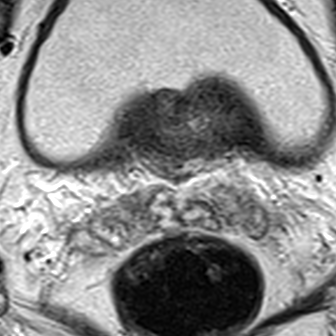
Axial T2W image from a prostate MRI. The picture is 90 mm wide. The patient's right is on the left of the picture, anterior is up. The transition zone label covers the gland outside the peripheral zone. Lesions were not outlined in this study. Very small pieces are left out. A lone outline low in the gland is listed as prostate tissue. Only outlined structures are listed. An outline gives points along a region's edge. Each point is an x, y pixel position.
This slice is at the base. The transition zone is at outline (196, 96) (212, 98) (221, 105) (224, 113) (221, 126) (210, 137) (198, 142) (182, 145) (169, 140) (161, 132) (161, 115) (168, 108).